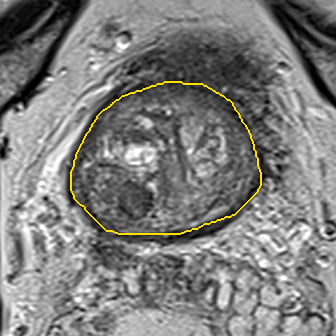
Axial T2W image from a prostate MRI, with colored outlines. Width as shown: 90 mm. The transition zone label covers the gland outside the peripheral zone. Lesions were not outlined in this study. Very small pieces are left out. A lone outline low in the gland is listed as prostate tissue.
{"yellow": "transition zone (TZ)"}